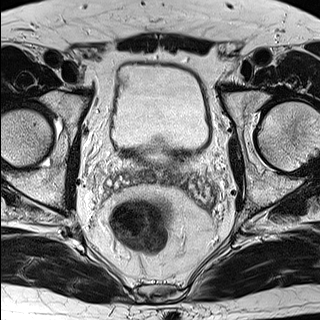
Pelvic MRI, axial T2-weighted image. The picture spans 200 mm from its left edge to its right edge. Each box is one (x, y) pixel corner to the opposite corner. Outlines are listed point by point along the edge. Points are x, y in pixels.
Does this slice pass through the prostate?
No. The slice is superior to the prostate base.